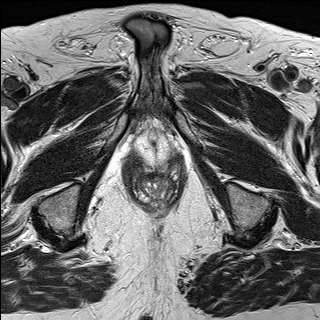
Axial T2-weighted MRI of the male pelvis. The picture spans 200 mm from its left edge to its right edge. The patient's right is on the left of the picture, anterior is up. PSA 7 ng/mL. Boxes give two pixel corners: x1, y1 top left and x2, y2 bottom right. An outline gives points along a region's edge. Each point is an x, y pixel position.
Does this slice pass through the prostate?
This slice does not pass through the prostate. The slice is inferior to the prostate apex.